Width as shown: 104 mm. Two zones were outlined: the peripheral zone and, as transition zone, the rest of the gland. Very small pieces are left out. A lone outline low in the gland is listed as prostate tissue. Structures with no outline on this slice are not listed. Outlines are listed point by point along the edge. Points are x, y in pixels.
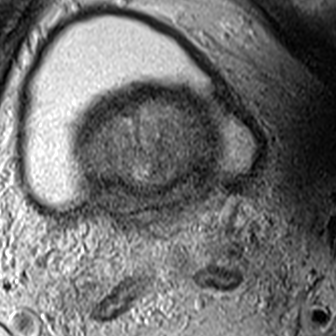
Axial T2W image from a prostate MRI. This slice is at the base. Transition zone: outline (149, 94) (180, 94) (204, 107) (213, 159) (158, 194) (96, 183) (82, 151) (91, 119) (109, 104).